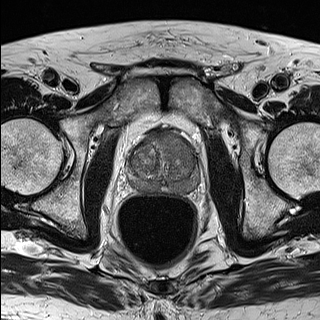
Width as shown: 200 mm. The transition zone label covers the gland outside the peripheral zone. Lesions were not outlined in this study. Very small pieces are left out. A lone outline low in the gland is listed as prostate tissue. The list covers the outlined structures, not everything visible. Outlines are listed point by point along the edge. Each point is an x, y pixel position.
T2-weighted prostate MRI, transverse slice. Level: mid-gland. The peripheral zone (PZ) is at outline (128, 160) (130, 165) (135, 173) (143, 179) (153, 182) (174, 182) (185, 179) (192, 172) (198, 161) (197, 186) (193, 191) (184, 195) (174, 193) (137, 191) (129, 183) (126, 172). The transition zone (TZ) is at outline (163, 132) (185, 140) (197, 153) (198, 164) (186, 180) (152, 183) (139, 177) (129, 166) (128, 159) (141, 143). The gland measures 45 mm transverse by 39 mm anteroposterior on this slice. The transition zone makes up about 70% of the gland's cross-section.